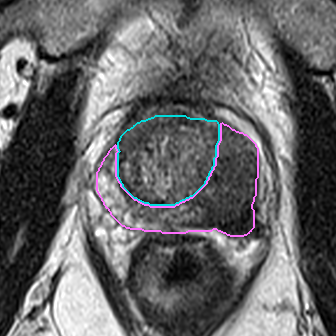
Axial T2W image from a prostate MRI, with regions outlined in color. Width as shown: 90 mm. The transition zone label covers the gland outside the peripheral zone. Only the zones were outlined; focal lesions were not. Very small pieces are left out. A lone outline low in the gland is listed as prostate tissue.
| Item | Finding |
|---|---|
| Magenta | peripheral zone (PZ) |
| Cyan | transition zone |
The slice passes through the prostate at the mid-gland. On this slice the prostate is 44 mm wide and 33 mm front to back. About 45% of the gland's area here is transition zone.